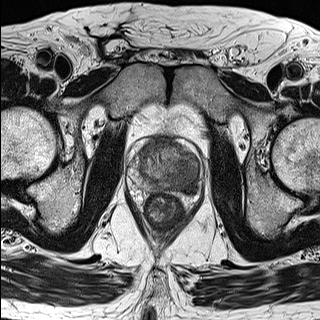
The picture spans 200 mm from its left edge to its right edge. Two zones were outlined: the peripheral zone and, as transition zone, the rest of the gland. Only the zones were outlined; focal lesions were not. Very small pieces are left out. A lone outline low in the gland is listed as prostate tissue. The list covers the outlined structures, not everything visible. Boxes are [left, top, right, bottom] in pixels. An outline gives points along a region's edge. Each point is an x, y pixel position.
{"study": "Prostate MRI, axial T2-weighted image", "level": "mid-gland", "peripheral zone": "outline 185,147 196,156 199,164 198,186 194,194 185,194 181,191 150,193 138,188 130,178 128,173 129,166 140,153 141,171 147,179 156,182 168,182 172,180 184,164 186,157", "transition zone (TZ)": "box [140, 145, 186, 182]", "transition zone share": "about 50% of the gland's area"}